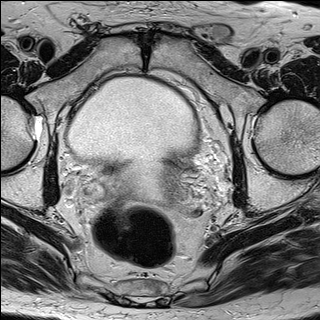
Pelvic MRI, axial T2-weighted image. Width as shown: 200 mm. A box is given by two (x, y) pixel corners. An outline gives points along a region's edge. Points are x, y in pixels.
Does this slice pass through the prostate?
No. The slice is superior to the prostate base.